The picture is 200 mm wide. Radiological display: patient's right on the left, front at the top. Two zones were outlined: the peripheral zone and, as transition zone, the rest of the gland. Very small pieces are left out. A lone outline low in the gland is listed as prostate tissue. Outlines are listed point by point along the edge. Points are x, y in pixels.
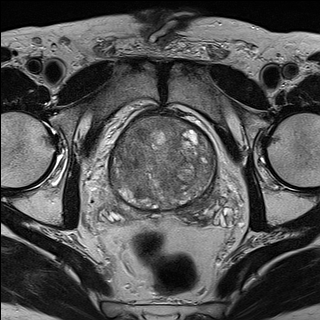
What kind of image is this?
T2-weighted prostate MRI, transverse slice.
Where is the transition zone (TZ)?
Outline 147,114 173,115 186,120 207,138 215,154 215,174 209,188 195,200 173,209 150,210 128,204 111,182 110,159 118,139 131,122.